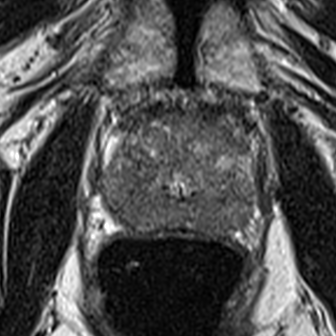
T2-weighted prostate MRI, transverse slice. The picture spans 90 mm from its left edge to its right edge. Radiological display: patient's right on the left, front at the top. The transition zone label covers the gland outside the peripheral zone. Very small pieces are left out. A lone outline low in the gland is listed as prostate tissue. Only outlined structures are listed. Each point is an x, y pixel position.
Findings: Position of the peripheral zone: (228, 207). Transition zone: (185, 155).